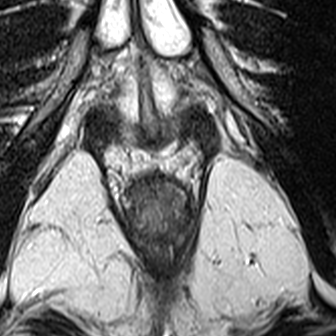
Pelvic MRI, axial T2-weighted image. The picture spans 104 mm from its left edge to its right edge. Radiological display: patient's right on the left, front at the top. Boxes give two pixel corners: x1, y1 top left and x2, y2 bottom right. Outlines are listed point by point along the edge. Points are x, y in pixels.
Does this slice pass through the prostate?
The prostate is not on this slice. The slice is inferior to the prostate apex.